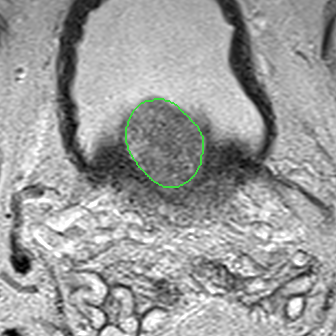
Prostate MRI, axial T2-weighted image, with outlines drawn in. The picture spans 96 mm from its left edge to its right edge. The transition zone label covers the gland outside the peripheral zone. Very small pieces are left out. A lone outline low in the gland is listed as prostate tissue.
Green: the transition zone.
This slice is at the base.